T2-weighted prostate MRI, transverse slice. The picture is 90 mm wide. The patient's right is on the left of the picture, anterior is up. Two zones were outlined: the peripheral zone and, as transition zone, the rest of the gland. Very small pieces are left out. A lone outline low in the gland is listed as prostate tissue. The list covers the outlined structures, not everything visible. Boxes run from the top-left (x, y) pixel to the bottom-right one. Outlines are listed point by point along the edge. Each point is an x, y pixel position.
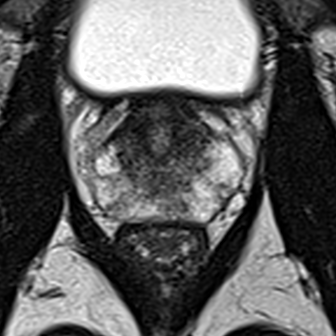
- Position of the peripheral zone: outline 208,135 233,148 238,158 238,185 208,220 141,223 122,221 103,211 89,180 91,161 103,146 112,144 126,174 139,188 148,193 169,193 196,173.
- Transition zone: box (111, 106) to (209, 193).
- The peripheral zone is hyperintense to the transition zone.